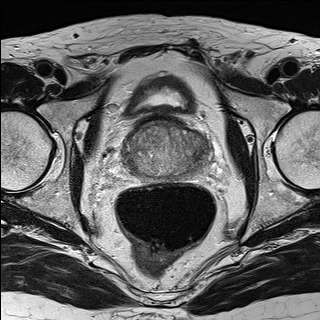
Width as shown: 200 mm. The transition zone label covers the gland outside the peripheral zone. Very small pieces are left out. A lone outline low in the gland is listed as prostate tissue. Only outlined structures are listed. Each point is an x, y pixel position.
Findings: Prostate MRI, axial T2-weighted image. Position of the peripheral zone: (206, 160). The transition zone is at (161, 148). On this slice the prostate is 56 mm wide and 37 mm front to back.